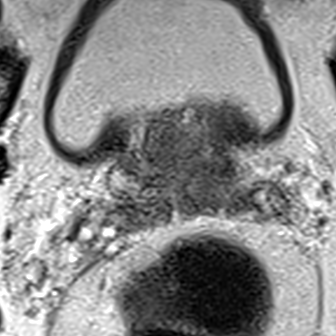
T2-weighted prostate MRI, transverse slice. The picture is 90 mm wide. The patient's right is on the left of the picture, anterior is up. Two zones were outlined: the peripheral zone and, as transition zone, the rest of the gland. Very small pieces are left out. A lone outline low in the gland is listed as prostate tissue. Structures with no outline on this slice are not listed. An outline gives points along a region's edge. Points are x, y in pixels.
{"level": "base", "transition zone (TZ)": "outline (190, 115) (212, 119) (224, 130) (230, 144) (225, 171) (198, 186) (138, 179) (121, 150) (128, 128) (141, 117)"}